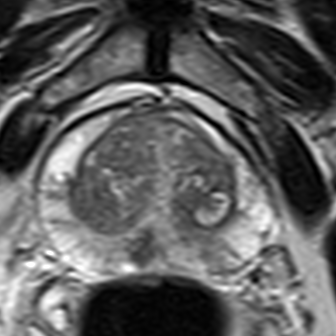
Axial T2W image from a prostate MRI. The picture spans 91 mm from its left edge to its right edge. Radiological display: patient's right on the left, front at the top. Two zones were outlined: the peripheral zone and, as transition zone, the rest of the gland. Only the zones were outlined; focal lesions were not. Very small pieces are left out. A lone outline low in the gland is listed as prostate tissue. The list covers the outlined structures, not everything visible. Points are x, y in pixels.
Findings: Peripheral zone: (157, 238). The transition zone is at (145, 162). The gland measures 61 mm transverse by 46 mm anteroposterior on this slice. The transition zone makes up about 50% of the gland's cross-section. The peripheral zone is hyperintense to the transition zone.